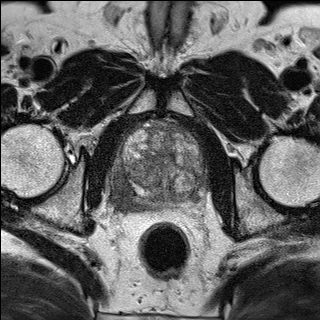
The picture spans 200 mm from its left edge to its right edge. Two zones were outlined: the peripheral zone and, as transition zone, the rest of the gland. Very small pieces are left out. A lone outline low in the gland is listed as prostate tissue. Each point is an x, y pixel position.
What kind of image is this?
Axial T2-weighted MRI of the prostate.
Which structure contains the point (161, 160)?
The transition zone (TZ).